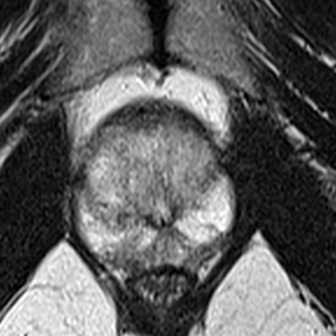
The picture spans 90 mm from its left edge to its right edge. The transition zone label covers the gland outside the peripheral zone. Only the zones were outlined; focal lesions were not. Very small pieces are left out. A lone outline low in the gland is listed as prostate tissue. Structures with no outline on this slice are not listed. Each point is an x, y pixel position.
Findings: Prostate MRI, axial T2-weighted image. Position of the peripheral zone (PZ): (201, 221). The transition zone (TZ) is at (144, 166). About 65% of the gland's area here is transition zone.